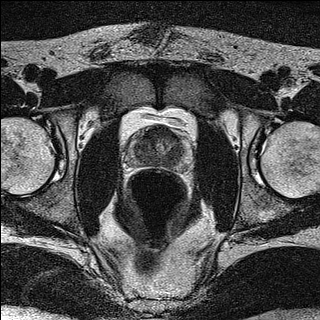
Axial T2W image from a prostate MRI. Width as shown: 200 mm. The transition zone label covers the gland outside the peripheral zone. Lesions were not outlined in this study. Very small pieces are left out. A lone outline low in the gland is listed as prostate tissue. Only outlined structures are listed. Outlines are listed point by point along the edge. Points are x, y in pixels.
- The peripheral zone (PZ) is at outline 149,126 136,143 135,152 138,157 149,164 155,165 173,164 179,159 182,154 182,146 180,142 180,137 182,137 189,143 192,150 192,159 184,171 174,172 162,166 132,167 127,163 126,152 132,135.
- Transition zone: outline 149,126 165,126 180,137 182,155 176,163 154,165 138,158 136,142.
- The gland measures 41 mm transverse by 29 mm anteroposterior on this slice.
- About 65% of the gland's area here is transition zone.
- The peripheral zone is hyperintense to the transition zone.